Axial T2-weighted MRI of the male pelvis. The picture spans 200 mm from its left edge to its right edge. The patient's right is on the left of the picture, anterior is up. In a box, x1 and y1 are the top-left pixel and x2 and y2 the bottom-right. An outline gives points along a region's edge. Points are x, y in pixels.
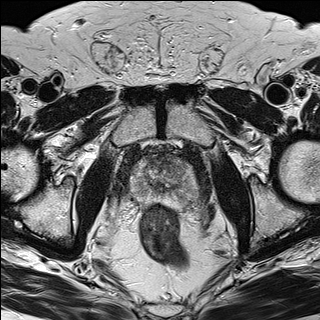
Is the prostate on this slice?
Yes.
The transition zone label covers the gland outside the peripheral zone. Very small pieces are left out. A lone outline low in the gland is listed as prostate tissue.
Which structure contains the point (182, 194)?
The peripheral zone.
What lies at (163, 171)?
The transition zone (TZ).